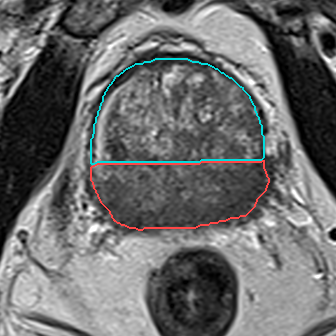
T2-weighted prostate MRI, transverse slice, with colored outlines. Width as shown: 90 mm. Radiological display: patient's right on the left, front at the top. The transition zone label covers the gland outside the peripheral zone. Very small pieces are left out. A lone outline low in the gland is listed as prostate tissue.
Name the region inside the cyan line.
The transition zone (TZ).
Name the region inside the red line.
The peripheral zone (PZ).